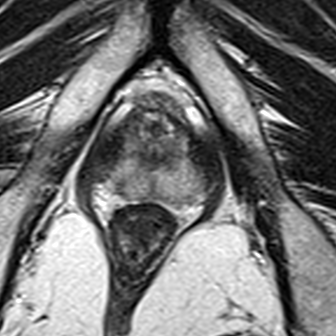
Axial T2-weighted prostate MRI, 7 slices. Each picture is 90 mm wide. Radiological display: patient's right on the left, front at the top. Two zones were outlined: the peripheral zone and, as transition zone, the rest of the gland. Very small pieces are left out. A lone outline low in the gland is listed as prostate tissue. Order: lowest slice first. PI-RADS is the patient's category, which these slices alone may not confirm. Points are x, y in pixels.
Picture 1, apex. The peripheral zone (PZ) is at (181, 183).
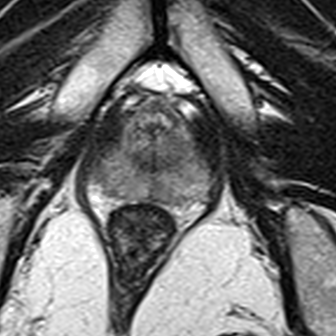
Picture 2, apex. Peripheral zone (PZ): (121, 175).
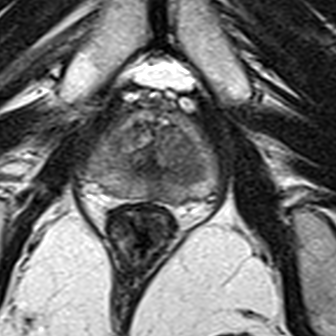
Picture 3, mid-gland. The peripheral zone (PZ) is at (100, 167).
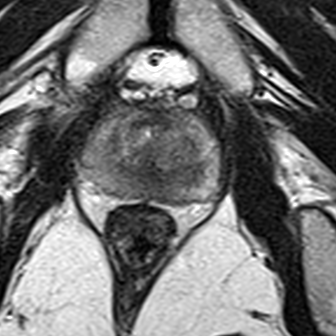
Picture 4, mid-gland. The peripheral zone (PZ) is at (95, 170).
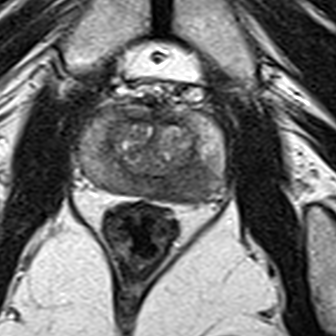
Picture 5, mid-gland. Position of the peripheral zone (PZ): (204, 172).
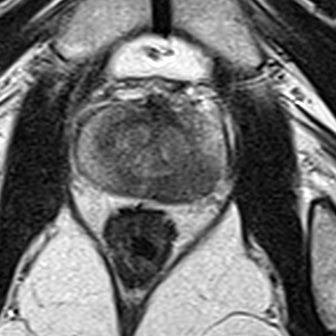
Picture 6, base. Position of the peripheral zone (PZ): (203, 169).
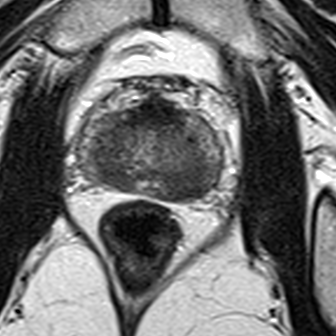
Picture 7, base. Peripheral zone (PZ): (197, 176).
At its widest the gland measures about 39 mm transverse by 26 mm anteroposterior. About 40% of the outlined gland is transition zone. PI-RADS category: 4, clinically significant cancer likely.